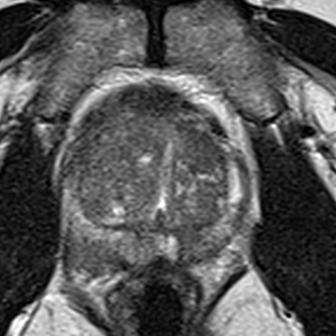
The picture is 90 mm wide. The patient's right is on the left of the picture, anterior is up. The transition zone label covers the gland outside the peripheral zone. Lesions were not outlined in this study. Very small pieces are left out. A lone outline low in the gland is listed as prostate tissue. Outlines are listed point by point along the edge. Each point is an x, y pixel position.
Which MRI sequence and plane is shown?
Prostate MRI, axial T2-weighted image.
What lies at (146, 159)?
The transition zone.
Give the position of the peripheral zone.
Outline 226,143 246,169 246,201 232,231 211,250 150,269 95,269 69,252 62,236 62,204 75,160 83,202 99,218 136,227 180,225 207,215 223,199 230,180.